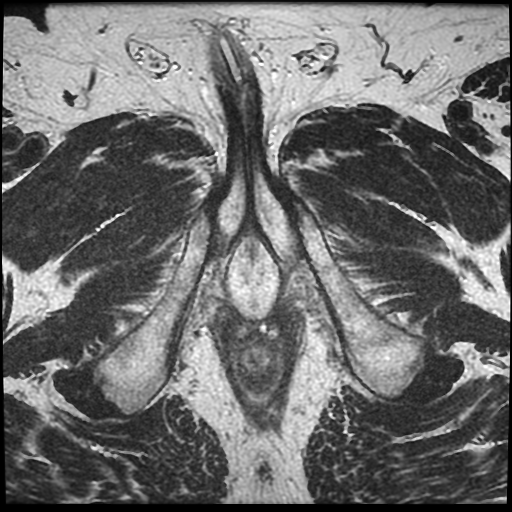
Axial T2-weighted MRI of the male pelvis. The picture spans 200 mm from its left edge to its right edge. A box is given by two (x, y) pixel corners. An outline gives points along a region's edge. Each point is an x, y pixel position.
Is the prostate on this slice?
No. The slice is inferior to the prostate apex.